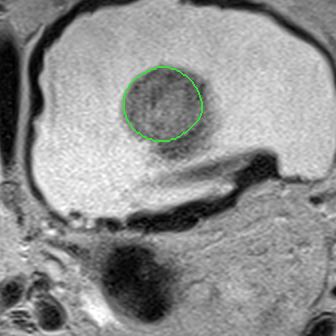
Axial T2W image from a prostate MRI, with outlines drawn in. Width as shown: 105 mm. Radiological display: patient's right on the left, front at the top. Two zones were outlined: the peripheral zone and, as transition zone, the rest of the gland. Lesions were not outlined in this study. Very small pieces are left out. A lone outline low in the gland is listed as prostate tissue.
- Outlined in green: the transition zone.
Level: base.